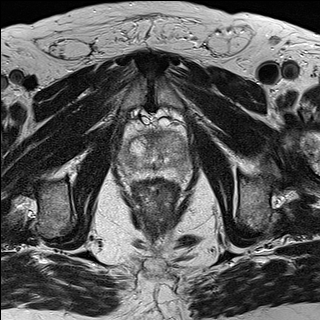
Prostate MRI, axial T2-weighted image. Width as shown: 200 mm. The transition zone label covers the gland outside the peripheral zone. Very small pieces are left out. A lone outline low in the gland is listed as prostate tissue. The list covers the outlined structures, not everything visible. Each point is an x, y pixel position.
{"level": "apex", "peripheral zone (PZ)": "(179, 170)", "transition zone": "(154, 149)", "transition zone share": "about 70% of the gland's area"}